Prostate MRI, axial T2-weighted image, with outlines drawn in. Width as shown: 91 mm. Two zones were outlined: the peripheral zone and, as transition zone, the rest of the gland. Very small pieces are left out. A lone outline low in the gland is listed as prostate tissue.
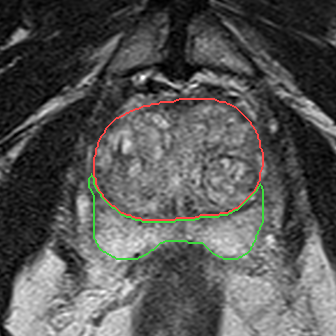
- Green: the peripheral zone.
- Red: the transition zone (TZ).
About 70% of the gland's area here is transition zone.